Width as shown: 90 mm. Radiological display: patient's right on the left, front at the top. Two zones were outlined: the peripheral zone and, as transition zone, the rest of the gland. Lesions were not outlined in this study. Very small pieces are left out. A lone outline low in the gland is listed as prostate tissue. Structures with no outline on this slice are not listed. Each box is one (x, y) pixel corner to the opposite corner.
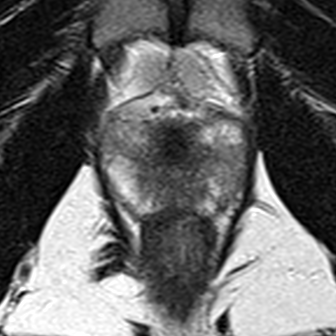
Axial T2W image from a prostate MRI. The slice passes through the prostate at the mid-gland. Peripheral zone (PZ): box (102, 94) to (247, 213). The transition zone (TZ) is at box (140, 122) to (205, 185). The transition zone makes up about 25% of the gland's cross-section. The peripheral zone is hyperintense to the transition zone.